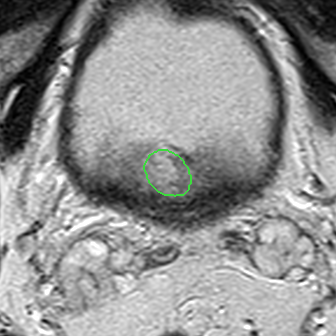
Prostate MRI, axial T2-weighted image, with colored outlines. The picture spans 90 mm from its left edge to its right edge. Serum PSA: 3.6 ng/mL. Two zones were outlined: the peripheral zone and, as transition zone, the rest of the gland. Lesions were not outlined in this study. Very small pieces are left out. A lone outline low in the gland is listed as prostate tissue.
The green line outlines the transition zone (TZ).
This slice is at the base.